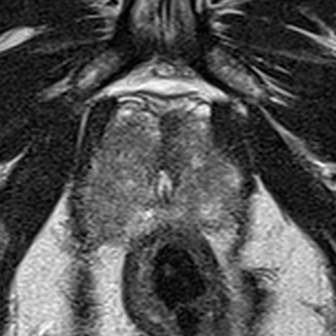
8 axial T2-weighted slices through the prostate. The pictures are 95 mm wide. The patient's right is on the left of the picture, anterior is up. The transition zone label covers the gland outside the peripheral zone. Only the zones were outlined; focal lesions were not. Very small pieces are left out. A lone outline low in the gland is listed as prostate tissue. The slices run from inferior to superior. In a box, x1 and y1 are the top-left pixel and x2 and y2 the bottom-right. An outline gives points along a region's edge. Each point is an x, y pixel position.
Picture 1, apex. Outlined prostate tissue: box x1=92 y1=124 x2=231 y2=235.
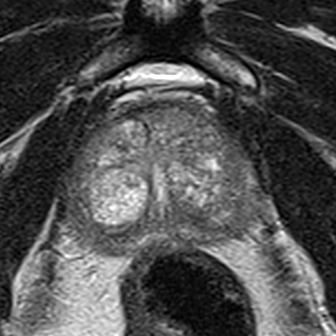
Picture 2, apex. Position of the peripheral zone: box x1=112 y1=222 x2=217 y2=246.
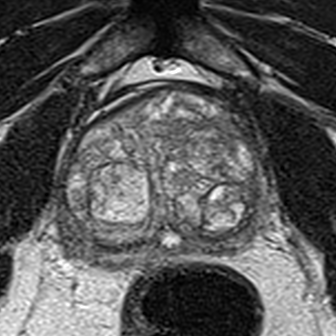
Picture 3, mid-gland. The peripheral zone is at outline 264,178 267,196 260,210 258,223 244,244 228,255 188,257 172,253 133,262 116,270 105,270 81,257 72,257 65,248 63,224 58,213 61,189 65,191 67,211 76,229 91,244 117,252 127,242 162,228 178,231 209,246 228,239 241,230 256,213.
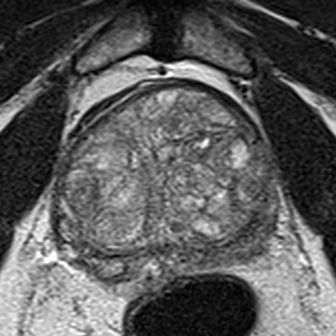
Picture 4, mid-gland. Peripheral zone: outline 270,176 276,188 276,200 271,210 271,226 260,246 260,252 246,264 230,264 220,268 162,266 140,277 101,279 67,261 59,248 59,231 63,238 71,244 111,257 150,255 214,246 236,235 253,221 264,203.
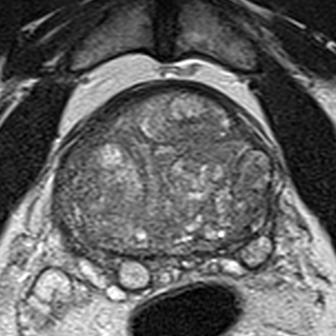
Picture 5. Transition zone (TZ): box x1=56 y1=84 x2=278 y2=259.
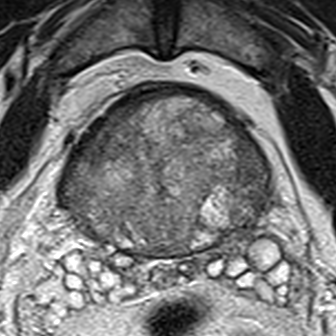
Picture 6. The transition zone (TZ) is at box x1=65 y1=84 x2=269 y2=255.
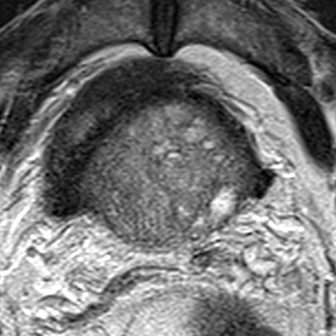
Picture 7, base. Transition zone (TZ): box x1=89 y1=95 x2=249 y2=246.
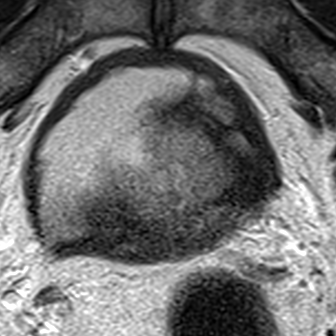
Picture 8, base. Position of the transition zone (TZ): box x1=127 y1=122 x2=220 y2=206.
Largest cross-section on picture 4: 61 x 55 mm (transverse x anteroposterior).